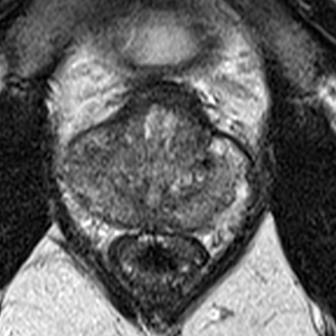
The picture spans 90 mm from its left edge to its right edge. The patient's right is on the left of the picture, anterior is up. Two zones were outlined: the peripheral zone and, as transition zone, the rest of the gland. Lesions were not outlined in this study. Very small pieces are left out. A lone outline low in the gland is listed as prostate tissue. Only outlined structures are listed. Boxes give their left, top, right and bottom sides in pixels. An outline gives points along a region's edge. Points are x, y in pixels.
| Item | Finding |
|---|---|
| Study | Prostate MRI, axial T2-weighted image |
| Level | mid-gland |
| Peripheral zone | outline (115, 124) (106, 168) (126, 195) (145, 204) (167, 204) (188, 195) (208, 168) (213, 135) (236, 151) (241, 175) (208, 232) (139, 230) (101, 220) (76, 202) (64, 180) (64, 158) (76, 141) |
| Transition zone | box left=106, top=109, right=213, bottom=204 |
| Gland size | 48 x 34 mm (transverse x anteroposterior) |